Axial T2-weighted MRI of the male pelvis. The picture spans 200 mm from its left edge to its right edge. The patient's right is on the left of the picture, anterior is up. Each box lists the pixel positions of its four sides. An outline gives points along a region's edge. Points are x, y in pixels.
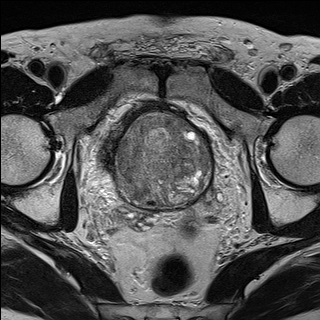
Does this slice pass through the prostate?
Yes.
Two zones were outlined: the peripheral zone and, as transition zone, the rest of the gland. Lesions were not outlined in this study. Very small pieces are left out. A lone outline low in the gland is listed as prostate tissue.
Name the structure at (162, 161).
The transition zone.